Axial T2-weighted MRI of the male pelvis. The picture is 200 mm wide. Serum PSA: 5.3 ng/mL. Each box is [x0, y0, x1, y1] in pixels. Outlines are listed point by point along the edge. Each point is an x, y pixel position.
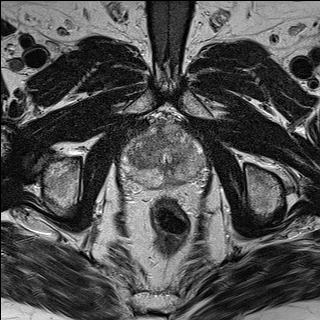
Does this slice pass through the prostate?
Yes.
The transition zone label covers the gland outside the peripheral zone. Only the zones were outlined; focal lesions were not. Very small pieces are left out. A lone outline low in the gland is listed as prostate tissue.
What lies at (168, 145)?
The transition zone (TZ).
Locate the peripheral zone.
(171, 175).